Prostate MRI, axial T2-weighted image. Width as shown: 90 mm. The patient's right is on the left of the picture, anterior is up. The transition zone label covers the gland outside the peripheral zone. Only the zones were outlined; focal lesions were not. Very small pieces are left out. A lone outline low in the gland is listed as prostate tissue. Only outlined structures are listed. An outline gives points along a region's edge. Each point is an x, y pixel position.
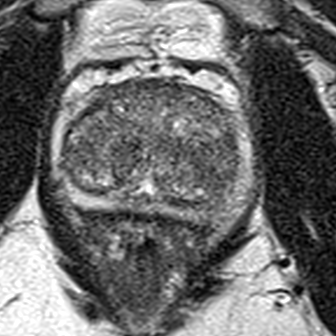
- The peripheral zone (PZ) is at outline 137,77 194,82 237,111 251,142 251,194 229,226 205,231 139,210 80,212 56,197 49,139 60,113, leaving out outline 136,89 182,89 223,117 235,166 213,198 174,207 92,193 70,178 70,126.
- Transition zone (TZ): outline 136,89 182,89 223,117 235,166 213,198 174,207 92,193 70,178 70,126.
- About 65% of the gland's area here is transition zone.